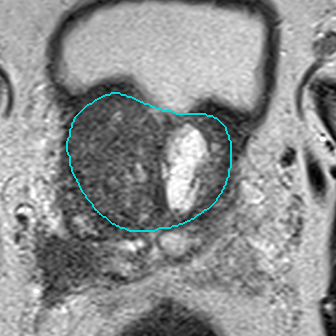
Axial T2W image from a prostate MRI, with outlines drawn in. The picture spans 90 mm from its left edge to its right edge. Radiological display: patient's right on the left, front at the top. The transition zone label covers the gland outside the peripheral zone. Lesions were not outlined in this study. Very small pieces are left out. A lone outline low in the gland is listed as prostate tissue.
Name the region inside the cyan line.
The transition zone (TZ).